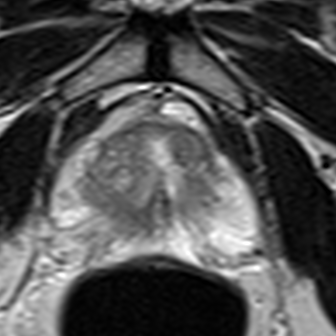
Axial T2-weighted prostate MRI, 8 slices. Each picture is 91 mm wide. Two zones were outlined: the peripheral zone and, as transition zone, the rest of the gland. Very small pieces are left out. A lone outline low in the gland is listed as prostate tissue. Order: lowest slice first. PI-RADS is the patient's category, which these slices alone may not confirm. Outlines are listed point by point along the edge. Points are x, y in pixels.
Picture 1, mid-gland. Position of the transition zone: outline 143,115 198,131 213,156 200,208 158,229 119,226 85,192 100,141.
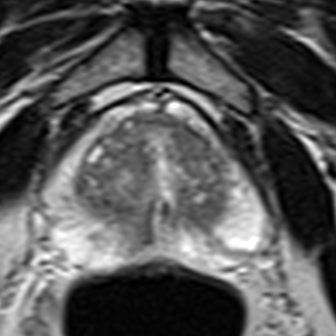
Picture 2, mid-gland. Position of the transition zone: outline 141,109 182,123 222,160 229,197 213,221 195,225 168,211 115,228 89,210 79,185 86,149.
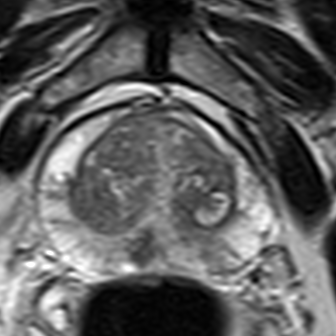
Picture 3, mid-gland. Position of the transition zone: outline 136,113 197,124 232,166 236,203 220,228 184,228 164,208 113,235 76,217 72,184 82,153.
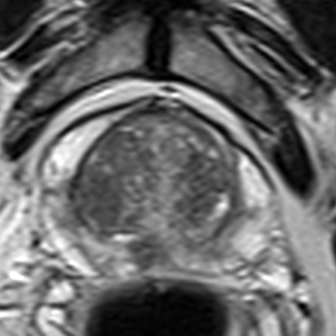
Picture 4, mid-gland. Transition zone: outline 139,106 189,113 228,152 243,206 213,242 181,242 150,221 101,235 76,217 72,194 86,152.
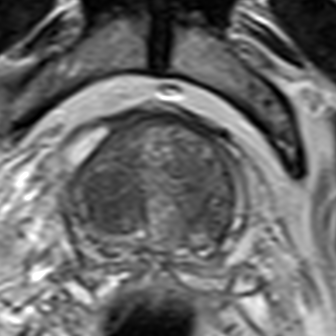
Picture 5, mid-gland. Transition zone: outline 137,108 178,116 225,148 237,217 218,246 119,250 75,213 75,169 111,134 113,117.
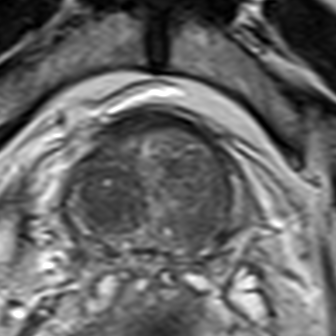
Picture 6. Position of the transition zone: outline 142,125 190,129 230,175 230,225 198,257 108,260 72,234 61,201 79,162.
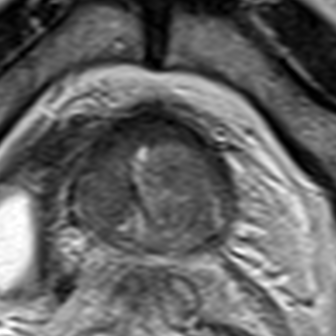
Picture 7, base. Position of the transition zone: outline 132,137 187,140 222,170 229,214 210,245 185,256 137,256 82,226 75,208 82,174 101,151.
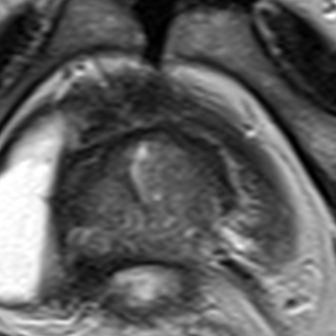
Picture 8, base. The transition zone is at outline 134,139 185,143 219,173 219,202 196,233 136,236 92,210 92,168.
At its widest the gland measures about 61 mm transverse by 46 mm anteroposterior. About 65% of the outlined gland is transition zone. About 35% of the outlined gland is peripheral zone. Assessment category: PI-RADS 5 (clinically significant cancer highly likely).